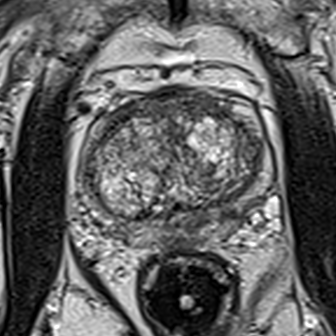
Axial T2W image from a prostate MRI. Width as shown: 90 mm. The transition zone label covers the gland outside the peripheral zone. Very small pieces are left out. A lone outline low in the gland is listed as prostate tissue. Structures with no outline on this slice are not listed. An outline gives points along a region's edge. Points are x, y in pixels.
This slice is at the mid-gland. Position of the peripheral zone: outline (109, 121) (93, 175) (103, 199) (123, 214) (201, 209) (233, 198) (245, 186) (259, 156) (262, 140) (273, 159) (275, 181) (238, 223) (214, 242) (176, 247) (141, 247) (122, 242) (89, 212) (79, 192) (79, 173) (88, 142). Transition zone: outline (178, 92) (219, 99) (249, 119) (264, 138) (253, 173) (238, 195) (214, 208) (122, 215) (92, 176) (109, 121) (134, 101). About 70% of the gland's area here is transition zone.